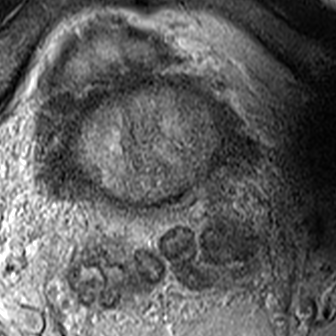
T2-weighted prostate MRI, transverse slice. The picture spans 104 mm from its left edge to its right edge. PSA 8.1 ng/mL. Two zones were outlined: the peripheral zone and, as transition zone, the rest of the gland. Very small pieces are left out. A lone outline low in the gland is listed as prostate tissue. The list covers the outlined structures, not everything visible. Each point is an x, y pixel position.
Level: base. The transition zone is at (145, 145).